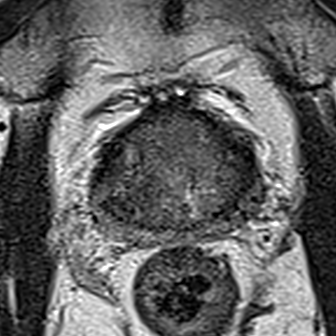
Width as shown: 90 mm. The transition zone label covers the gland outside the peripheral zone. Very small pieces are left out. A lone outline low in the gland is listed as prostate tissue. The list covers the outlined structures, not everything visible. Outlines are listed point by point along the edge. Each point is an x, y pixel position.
Prostate MRI, axial T2-weighted image. The slice passes through the prostate at the mid-gland. Position of the peripheral zone (PZ): outline 254,174 269,187 258,212 208,238 173,245 140,245 109,233 95,221 88,199 101,185 107,207 118,217 153,231 191,231 224,219 239,208 251,192. Transition zone (TZ): outline 168,101 211,112 255,161 244,207 192,233 145,231 113,217 100,198 114,142. On this slice the prostate is 49 mm wide and 38 mm front to back. About 85% of the gland's area here is transition zone.